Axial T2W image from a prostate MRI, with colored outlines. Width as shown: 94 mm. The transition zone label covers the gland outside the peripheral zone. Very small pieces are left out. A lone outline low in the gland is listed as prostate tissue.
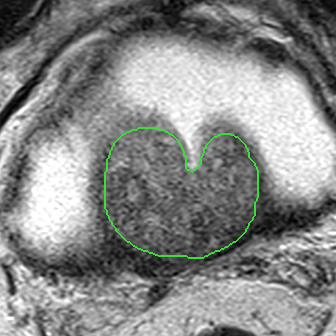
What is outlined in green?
The transition zone.
This slice is at the base.